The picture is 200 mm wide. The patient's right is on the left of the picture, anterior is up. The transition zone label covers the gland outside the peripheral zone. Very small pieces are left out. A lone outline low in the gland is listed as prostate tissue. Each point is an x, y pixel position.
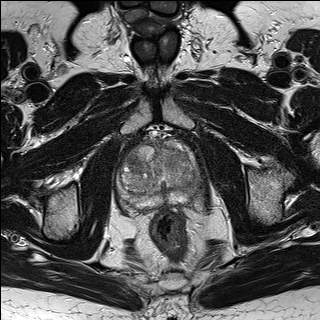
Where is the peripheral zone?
(168, 196).
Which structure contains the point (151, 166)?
The transition zone.
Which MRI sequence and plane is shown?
Axial T2W image from a prostate MRI.